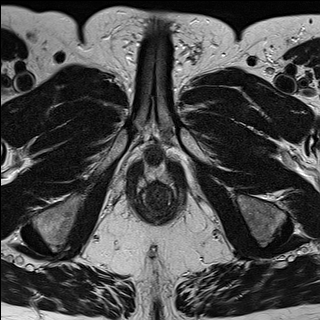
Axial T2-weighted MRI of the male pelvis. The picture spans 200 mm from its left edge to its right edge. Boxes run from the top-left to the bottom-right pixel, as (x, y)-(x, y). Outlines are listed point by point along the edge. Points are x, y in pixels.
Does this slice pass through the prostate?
No. The slice lies below the apex of the gland.